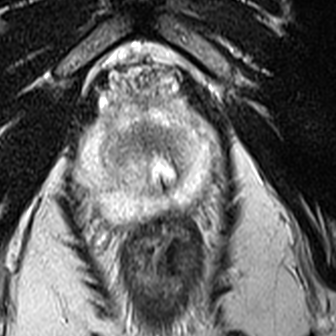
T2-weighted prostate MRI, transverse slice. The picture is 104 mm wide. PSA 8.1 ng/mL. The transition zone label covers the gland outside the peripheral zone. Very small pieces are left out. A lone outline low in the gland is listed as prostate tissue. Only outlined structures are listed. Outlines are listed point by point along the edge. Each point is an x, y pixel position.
Level: apex. Position of the peripheral zone (PZ): outline (182, 105) (193, 112) (213, 142) (215, 167) (205, 191) (186, 208) (156, 218) (136, 222) (110, 218) (92, 203) (82, 184) (80, 152) (86, 136) (106, 116) (108, 135) (102, 147) (102, 160) (110, 176) (128, 194) (155, 194) (167, 188) (185, 170) (193, 150) (193, 139) (185, 125). Position of the transition zone (TZ): outline (174, 100) (194, 138) (186, 171) (156, 195) (123, 193) (101, 161) (105, 115).